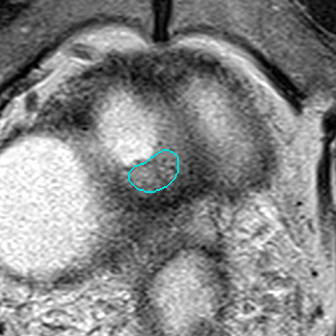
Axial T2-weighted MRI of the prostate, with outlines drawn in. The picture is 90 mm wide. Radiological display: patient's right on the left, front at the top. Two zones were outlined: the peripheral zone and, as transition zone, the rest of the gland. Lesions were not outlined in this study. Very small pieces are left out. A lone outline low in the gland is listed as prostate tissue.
Outlined in cyan: the transition zone (TZ).
The slice passes through the prostate at the base.